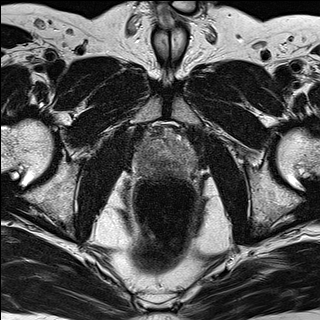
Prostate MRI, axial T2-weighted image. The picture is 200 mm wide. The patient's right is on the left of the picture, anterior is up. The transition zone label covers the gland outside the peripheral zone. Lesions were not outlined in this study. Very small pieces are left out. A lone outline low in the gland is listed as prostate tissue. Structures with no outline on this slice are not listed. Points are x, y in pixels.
{"level": "mid-gland", "peripheral zone": "(145, 168)", "transition zone": "(160, 149)", "transition zone share": "about 45% of the gland's area"}